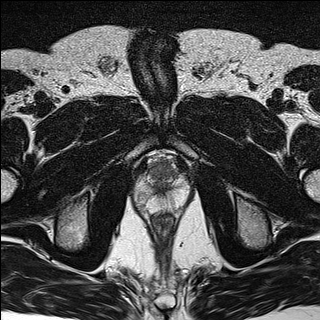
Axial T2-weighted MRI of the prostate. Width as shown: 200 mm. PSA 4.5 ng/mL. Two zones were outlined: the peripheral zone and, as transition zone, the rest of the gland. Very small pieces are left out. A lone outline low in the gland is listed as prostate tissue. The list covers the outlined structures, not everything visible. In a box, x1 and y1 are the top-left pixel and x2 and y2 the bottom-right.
- Level: apex.
- Position of the peripheral zone: box x1=136 y1=166 x2=190 y2=213.
- Position of the transition zone: box x1=151 y1=160 x2=170 y2=179.
- The gland measures 34 mm transverse by 33 mm anteroposterior on this slice.
- The peripheral zone has higher T2 signal than the transition zone.